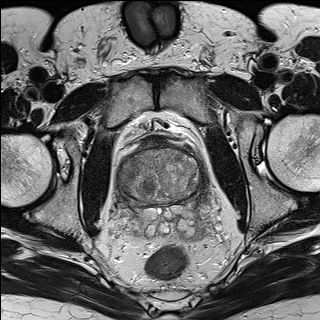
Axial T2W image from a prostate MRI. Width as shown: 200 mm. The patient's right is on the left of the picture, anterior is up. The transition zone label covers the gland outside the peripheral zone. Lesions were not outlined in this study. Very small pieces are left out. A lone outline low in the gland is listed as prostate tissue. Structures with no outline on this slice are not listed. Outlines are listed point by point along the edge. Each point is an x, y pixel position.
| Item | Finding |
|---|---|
| Transition zone (TZ) | outline 158,148 176,149 192,157 200,174 197,187 189,196 170,202 146,203 131,198 120,184 123,167 137,154 |